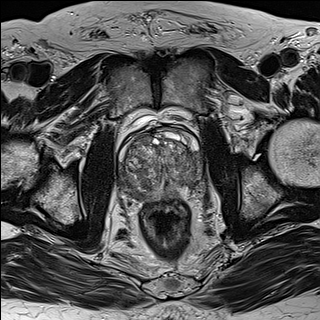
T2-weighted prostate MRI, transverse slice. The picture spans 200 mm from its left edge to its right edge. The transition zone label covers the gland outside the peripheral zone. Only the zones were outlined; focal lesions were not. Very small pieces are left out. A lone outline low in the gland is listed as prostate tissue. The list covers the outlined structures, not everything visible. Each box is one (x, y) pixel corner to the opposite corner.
Findings: Transition zone (TZ): box (123, 136) to (197, 197).